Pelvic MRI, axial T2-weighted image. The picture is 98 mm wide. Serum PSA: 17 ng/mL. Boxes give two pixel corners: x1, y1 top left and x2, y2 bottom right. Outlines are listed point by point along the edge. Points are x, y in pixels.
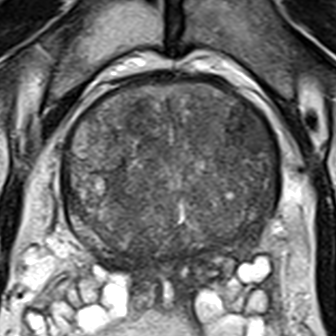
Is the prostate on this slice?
Yes.
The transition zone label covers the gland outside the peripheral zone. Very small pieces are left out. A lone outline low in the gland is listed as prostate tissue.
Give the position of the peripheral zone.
Outline 71,205 79,211 92,231 110,249 135,263 120,264 108,260 94,251 75,228 70,215.
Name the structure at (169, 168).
The transition zone (TZ).